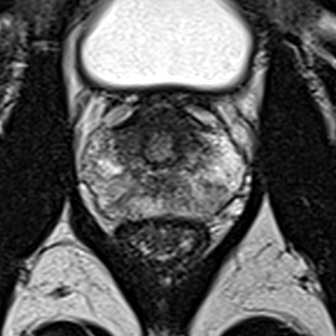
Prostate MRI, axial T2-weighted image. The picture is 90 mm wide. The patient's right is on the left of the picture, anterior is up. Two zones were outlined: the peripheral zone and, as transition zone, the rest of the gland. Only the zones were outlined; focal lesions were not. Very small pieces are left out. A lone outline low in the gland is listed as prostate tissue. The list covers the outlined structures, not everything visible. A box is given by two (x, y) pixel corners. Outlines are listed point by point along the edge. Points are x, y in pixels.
This slice is at the mid-gland. Position of the peripheral zone (PZ): outline (106, 127) (131, 175) (151, 195) (168, 193) (191, 171) (203, 154) (198, 135) (209, 129) (236, 147) (240, 183) (212, 216) (197, 222) (181, 214) (115, 218) (98, 203) (84, 173) (87, 146). The transition zone is at box (110, 106)-(209, 195). On this slice the prostate is 42 mm wide and 31 mm front to back. The peripheral zone has higher T2 signal than the transition zone.